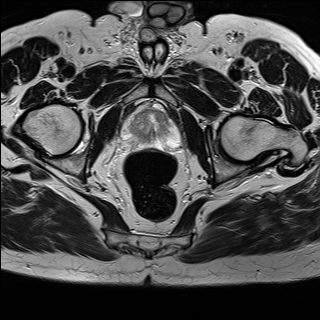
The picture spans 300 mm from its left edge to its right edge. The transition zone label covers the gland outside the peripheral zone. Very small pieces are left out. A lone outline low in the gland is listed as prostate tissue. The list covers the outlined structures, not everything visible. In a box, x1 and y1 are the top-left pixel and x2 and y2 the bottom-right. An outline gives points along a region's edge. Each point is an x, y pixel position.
Findings: T2-weighted prostate MRI, transverse slice. Peripheral zone: outline 145,103 159,105 175,123 182,136 178,149 165,150 155,144 125,146 122,143 121,127 124,121, with a gap at outline 147,108 163,112 167,118 164,134 152,140 140,139 130,130 135,115. Position of the transition zone: box x1=131 y1=108 x2=167 y2=140. On this slice the prostate is 57 mm wide and 44 mm front to back. About 45% of the gland's area here is transition zone. The peripheral zone has higher T2 signal than the transition zone.